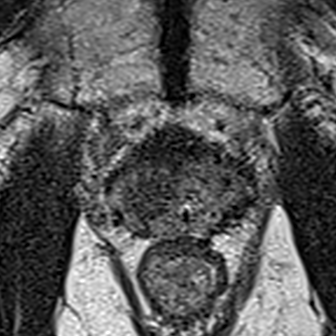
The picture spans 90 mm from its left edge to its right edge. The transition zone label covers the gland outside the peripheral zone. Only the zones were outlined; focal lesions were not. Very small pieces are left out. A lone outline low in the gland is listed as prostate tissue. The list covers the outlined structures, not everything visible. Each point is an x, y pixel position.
Findings: Axial T2W image from a prostate MRI. Peripheral zone (PZ): (248, 201). The transition zone is at (174, 181).